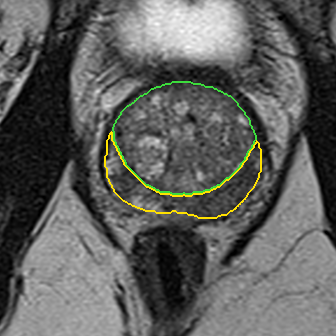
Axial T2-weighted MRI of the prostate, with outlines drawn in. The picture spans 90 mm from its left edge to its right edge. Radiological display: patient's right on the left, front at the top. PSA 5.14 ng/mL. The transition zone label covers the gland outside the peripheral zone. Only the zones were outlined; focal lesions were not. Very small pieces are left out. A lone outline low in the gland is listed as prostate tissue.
Yellow: the peripheral zone (PZ). Outlined in green: the transition zone (TZ).
Level: mid-gland.